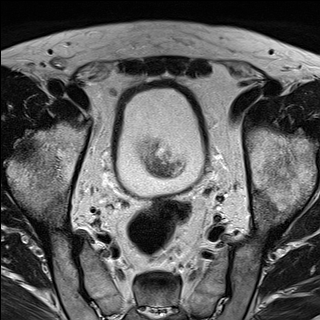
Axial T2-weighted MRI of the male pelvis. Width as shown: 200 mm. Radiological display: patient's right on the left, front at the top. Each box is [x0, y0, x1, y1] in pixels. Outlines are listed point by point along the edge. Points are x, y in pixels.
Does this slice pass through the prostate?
Yes.
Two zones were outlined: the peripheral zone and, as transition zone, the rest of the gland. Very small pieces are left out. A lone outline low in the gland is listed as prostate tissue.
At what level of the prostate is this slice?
Base.
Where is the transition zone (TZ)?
Outline 152,141 160,143 172,157 184,161 179,173 164,177 149,168 143,153.